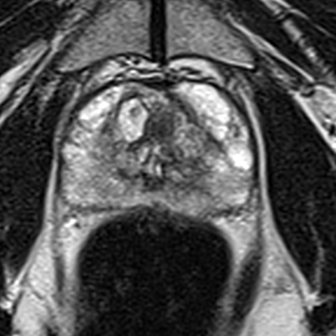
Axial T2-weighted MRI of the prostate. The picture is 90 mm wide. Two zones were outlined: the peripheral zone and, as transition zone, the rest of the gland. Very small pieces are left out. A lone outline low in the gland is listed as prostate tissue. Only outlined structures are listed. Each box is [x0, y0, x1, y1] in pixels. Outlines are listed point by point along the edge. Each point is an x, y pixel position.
The slice passes through the prostate at the mid-gland. Position of the peripheral zone: outline 118,82 130,83 100,137 100,151 113,175 136,185 170,185 204,168 217,153 217,144 194,126 171,84 209,82 228,96 247,124 252,139 249,199 232,213 210,217 152,208 87,210 68,203 61,194 61,145 77,113 101,89. The transition zone is at box [100, 82, 217, 185]. On this slice the prostate is 51 mm wide and 36 mm front to back. About 40% of the gland's area here is transition zone. The peripheral zone has higher T2 signal than the transition zone.